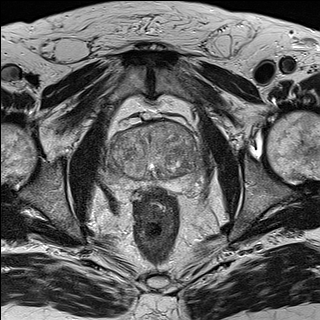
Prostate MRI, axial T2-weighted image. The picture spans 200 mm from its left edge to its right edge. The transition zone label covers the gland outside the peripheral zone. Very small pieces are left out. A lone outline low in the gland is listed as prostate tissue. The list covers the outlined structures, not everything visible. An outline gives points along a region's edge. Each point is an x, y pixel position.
{"peripheral zone": "outline 110,147 111,156 120,171 126,177 133,180 154,178 169,179 196,171 204,167 205,171 201,181 196,186 187,190 171,190 158,185 147,185 138,188 124,188 117,185 111,179 107,171 107,152", "transition zone (TZ)": "outline 157,121 170,121 190,131 202,150 206,167 170,180 125,177 111,157 111,143 135,126", "gland size": "61 x 43 mm (transverse x anteroposterior)", "transition zone share": "about 80% of the gland's area"}